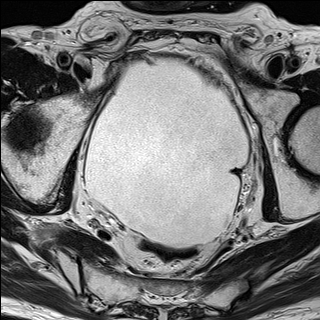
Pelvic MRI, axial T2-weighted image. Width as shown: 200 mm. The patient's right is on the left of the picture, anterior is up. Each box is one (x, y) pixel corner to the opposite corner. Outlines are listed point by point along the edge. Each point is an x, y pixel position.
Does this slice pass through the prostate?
No. The slice lies above the base of the gland.